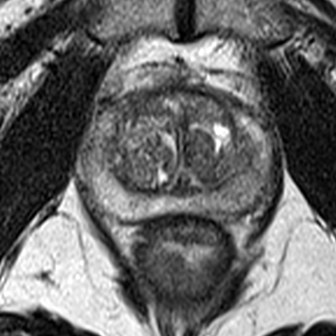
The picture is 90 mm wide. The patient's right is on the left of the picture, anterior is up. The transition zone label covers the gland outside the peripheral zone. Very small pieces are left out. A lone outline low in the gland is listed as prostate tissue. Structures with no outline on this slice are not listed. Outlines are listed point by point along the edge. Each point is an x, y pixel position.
Axial T2-weighted MRI of the prostate. This slice is at the mid-gland. The peripheral zone (PZ) is at outline 222,97 242,106 256,120 270,149 268,182 249,206 232,213 167,211 148,218 119,218 95,201 86,182 86,155 96,124 117,107 121,116 111,135 109,160 127,190 185,195 213,192 224,185 235,172 237,149. Transition zone: outline 165,88 224,98 239,166 219,191 170,197 118,184 107,161 118,105. The transition zone makes up about 60% of the gland's cross-section. The peripheral zone has higher T2 signal than the transition zone.